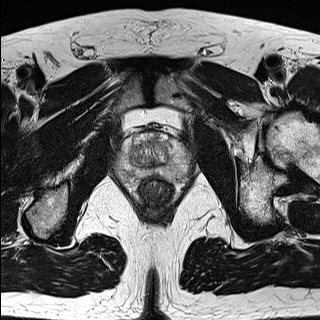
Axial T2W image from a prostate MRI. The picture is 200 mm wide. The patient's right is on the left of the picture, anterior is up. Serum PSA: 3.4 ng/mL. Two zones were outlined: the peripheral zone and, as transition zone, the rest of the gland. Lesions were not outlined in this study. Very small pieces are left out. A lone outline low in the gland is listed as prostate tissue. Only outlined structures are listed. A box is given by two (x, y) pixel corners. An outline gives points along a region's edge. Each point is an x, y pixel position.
Peripheral zone: outline (161, 132) (179, 137) (189, 148) (191, 168) (187, 175) (179, 181) (164, 181) (151, 176) (138, 183) (122, 182) (117, 175) (117, 159) (125, 140) (131, 135) (145, 133) (136, 137) (131, 145) (132, 160) (138, 166) (157, 167) (163, 164) (169, 155) (168, 140). The transition zone is at box (130, 131)-(169, 167). The transition zone makes up about 35% of the gland's cross-section.